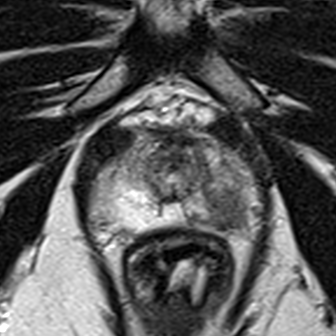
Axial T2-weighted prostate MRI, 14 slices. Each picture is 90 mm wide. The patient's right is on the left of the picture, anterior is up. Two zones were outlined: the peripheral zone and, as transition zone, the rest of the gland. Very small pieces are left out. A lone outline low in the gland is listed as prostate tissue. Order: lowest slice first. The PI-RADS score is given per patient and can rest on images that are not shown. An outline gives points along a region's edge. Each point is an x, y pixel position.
Picture 1, apex. Position of the peripheral zone: outline 185,129 217,136 252,169 259,190 252,219 228,232 201,224 117,231 99,222 96,173 143,130 159,134 147,163 153,191 183,195 205,181 205,160.
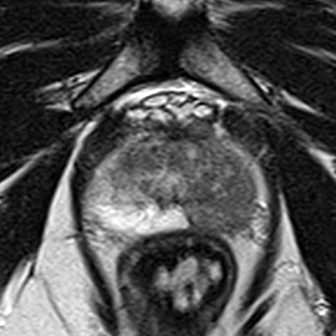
Picture 2, apex. The peripheral zone is at outline 142,131 117,167 117,181 128,194 174,203 209,198 219,188 222,165 203,134 216,133 249,159 261,180 264,200 252,223 230,234 198,231 131,241 96,233 82,212 84,187 129,133.
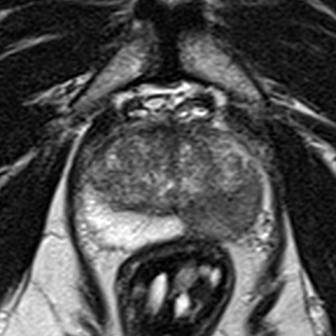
Picture 3, mid-gland. Position of the peripheral zone: outline 224,137 245,148 264,181 252,233 223,243 169,241 139,250 96,245 79,207 84,171 98,181 113,210 168,215 211,203 228,188 231,152.
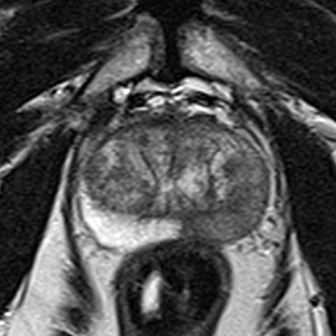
Picture 4, mid-gland. Position of the peripheral zone: outline 234,134 256,150 266,172 263,212 244,236 235,241 181,236 118,252 106,250 91,235 78,201 82,178 104,205 130,213 206,215 220,210 240,192 245,180.
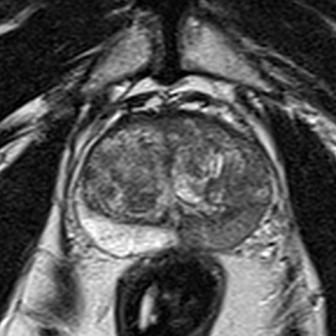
Picture 5, mid-gland. Position of the peripheral zone: outline 232,133 245,136 259,148 273,179 268,205 247,238 223,250 169,248 115,257 96,245 79,223 75,192 83,171 87,198 118,217 189,220 230,212 247,199 250,190 247,165 231,140.
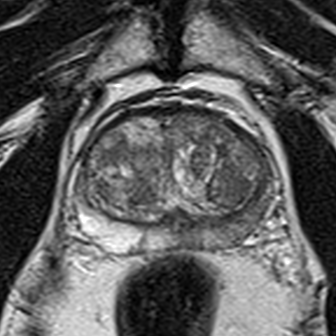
Picture 6, mid-gland. Peripheral zone: outline 262,152 273,172 273,198 254,233 233,247 117,255 100,247 77,221 75,192 83,167 84,188 89,200 123,220 152,224 163,220 210,220 234,215 243,210 263,186 266,168.
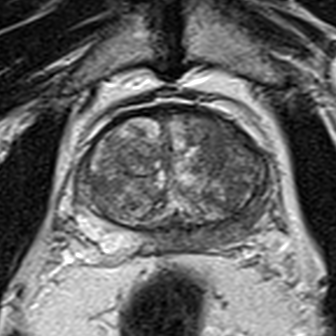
Picture 7, mid-gland. Peripheral zone: outline 88,153 86,199 89,204 105,215 139,227 159,229 171,224 199,224 225,219 249,200 267,165 271,174 271,193 263,215 239,243 216,250 174,250 151,255 124,255 87,238 77,226 77,176.
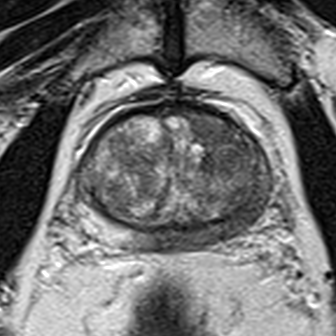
Picture 8, mid-gland. Position of the peripheral zone: outline 257,146 268,159 273,174 270,196 261,214 253,222 221,243 197,250 115,248 93,240 77,214 77,187 80,181 109,217 127,224 137,227 185,227 213,222 238,208 252,192 259,164.
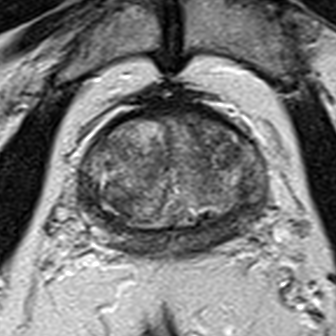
Picture 9, mid-gland. The peripheral zone is at outline 246,138 258,149 264,164 266,209 244,229 214,245 183,255 148,257 110,245 93,233 82,217 79,179 85,171 95,182 107,213 120,224 149,229 202,226 240,202 247,171.
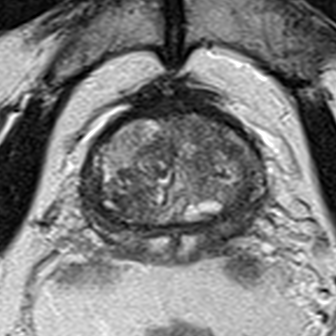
Picture 10, mid-gland. The peripheral zone is at outline 246,141 261,162 263,191 259,205 245,228 211,257 161,259 133,254 102,235 86,209 84,178 89,159 95,157 103,185 103,202 116,217 160,227 208,222 225,212 240,197 247,183.
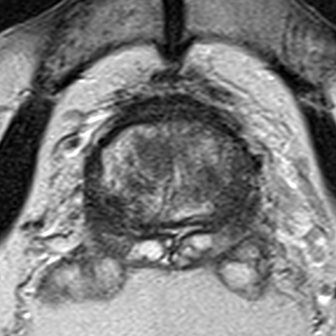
Picture 11, base. Transition zone: outline 157,102 205,109 248,141 258,186 237,223 148,237 100,221 88,196 90,157 129,111.
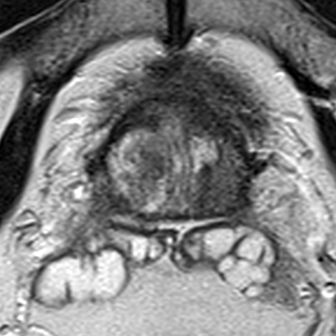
Picture 12, base. Position of the transition zone: outline 146,99 190,103 236,135 252,169 240,210 155,224 112,203 101,154.
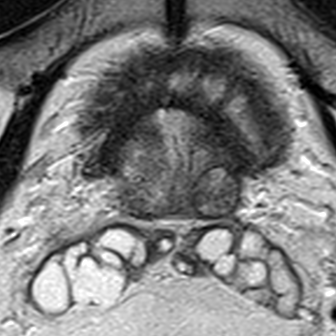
Picture 13, base. Position of the transition zone: outline 159,106 199,113 233,152 242,186 232,214 139,217 110,193 117,130.
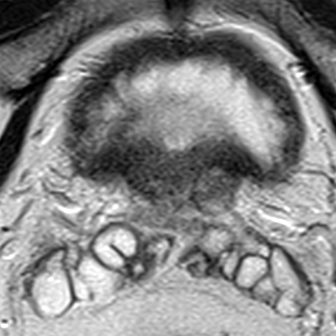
Picture 14, base. The transition zone is at outline 203,143 226,143 235,159 238,193 231,205 207,213 154,203 142,193 135,167 145,150 189,152.
Largest cross-section: about 54 x 40 mm (transverse x anteroposterior). The transition zone accounts for about 70% of the outlined gland volume. Assessment category: PI-RADS 3 (equivocal for clinically significant cancer).